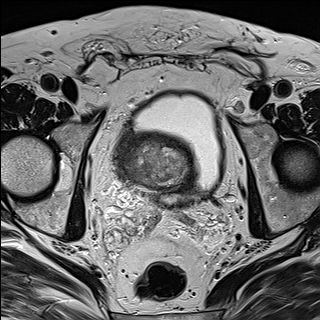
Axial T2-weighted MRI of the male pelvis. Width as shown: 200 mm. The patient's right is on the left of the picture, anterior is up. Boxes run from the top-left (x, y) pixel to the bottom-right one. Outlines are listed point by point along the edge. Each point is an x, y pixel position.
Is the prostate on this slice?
Yes.
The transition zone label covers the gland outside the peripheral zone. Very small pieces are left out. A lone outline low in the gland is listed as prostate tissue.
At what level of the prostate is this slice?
Base.
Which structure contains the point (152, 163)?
The transition zone.